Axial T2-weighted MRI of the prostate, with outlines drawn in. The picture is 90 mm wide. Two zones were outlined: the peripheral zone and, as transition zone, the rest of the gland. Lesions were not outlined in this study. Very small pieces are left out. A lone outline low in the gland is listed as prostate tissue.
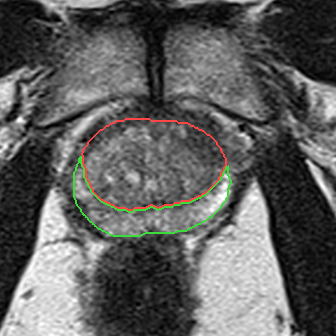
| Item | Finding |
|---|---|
| Green | peripheral zone (PZ) |
| Red | transition zone (TZ) |
The gland measures 43 mm transverse by 32 mm anteroposterior on this slice.